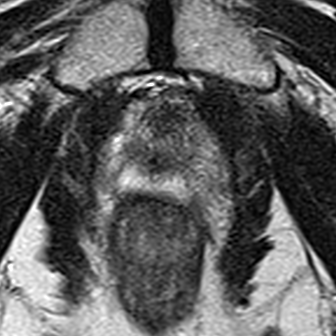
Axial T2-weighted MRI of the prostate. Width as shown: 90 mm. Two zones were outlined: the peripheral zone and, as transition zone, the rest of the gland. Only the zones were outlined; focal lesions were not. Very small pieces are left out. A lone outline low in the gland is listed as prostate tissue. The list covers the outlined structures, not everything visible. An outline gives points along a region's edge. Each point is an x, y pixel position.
The slice passes through the prostate at the apex. Position of the peripheral zone: outline (148, 98) (195, 110) (214, 137) (212, 178) (186, 200) (133, 193) (110, 168) (122, 114), leaving out outline (161, 108) (179, 113) (190, 126) (193, 144) (181, 157) (155, 157) (137, 144) (139, 122). Transition zone (TZ): outline (161, 108) (179, 113) (190, 126) (193, 144) (181, 157) (155, 157) (137, 144) (139, 122). The peripheral zone is hyperintense to the transition zone.